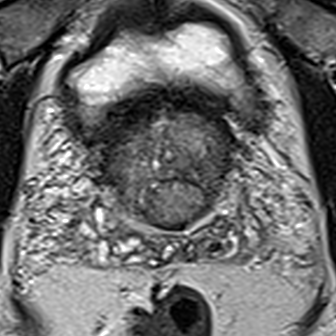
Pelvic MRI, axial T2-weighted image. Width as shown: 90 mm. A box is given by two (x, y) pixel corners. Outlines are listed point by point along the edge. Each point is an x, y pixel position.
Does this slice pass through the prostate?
Yes.
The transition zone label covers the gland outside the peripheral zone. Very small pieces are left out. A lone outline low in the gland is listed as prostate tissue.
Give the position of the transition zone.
Outline (170, 96) (213, 111) (232, 148) (212, 201) (191, 221) (165, 226) (121, 196) (109, 150) (134, 111).
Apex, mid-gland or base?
Base.